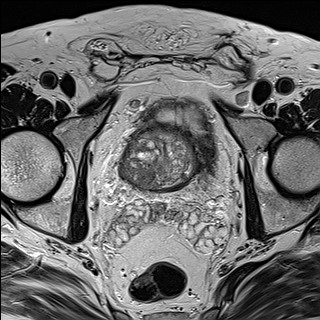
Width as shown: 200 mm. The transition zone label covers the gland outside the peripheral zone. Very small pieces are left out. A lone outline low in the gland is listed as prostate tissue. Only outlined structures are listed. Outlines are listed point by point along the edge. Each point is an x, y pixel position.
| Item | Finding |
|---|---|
| Study | T2-weighted prostate MRI, transverse slice |
| Transition zone | outline 155,126 179,132 195,152 195,174 186,183 149,191 123,178 119,166 130,142 137,133 |